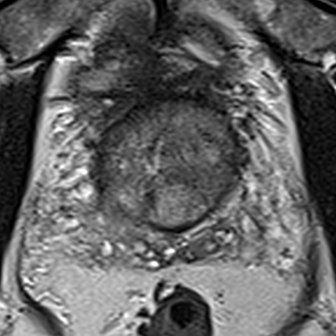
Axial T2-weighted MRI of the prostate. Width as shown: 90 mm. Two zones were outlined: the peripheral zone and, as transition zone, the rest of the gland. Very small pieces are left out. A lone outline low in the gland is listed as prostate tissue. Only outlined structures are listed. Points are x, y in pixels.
Transition zone: (167, 159).